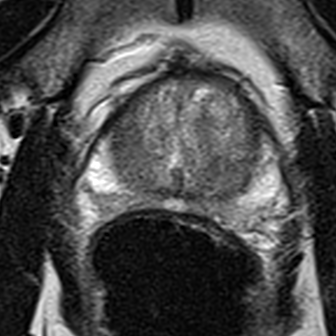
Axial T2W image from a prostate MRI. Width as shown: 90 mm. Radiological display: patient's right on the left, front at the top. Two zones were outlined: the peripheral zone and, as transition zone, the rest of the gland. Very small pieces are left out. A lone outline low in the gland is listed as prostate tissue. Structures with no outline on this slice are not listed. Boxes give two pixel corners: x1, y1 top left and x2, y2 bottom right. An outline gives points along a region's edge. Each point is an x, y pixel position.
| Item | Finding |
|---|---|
| Peripheral zone | outline 115,126 114,156 121,179 141,192 185,197 219,197 241,187 256,165 256,138 252,127 261,129 272,139 277,151 277,192 253,211 232,218 210,218 159,207 121,211 107,206 93,192 88,168 95,144 |
| Transition zone | box x1=114 y1=78 x2=256 y2=197 |
| Gland size | 51 x 38 mm (transverse x anteroposterior) |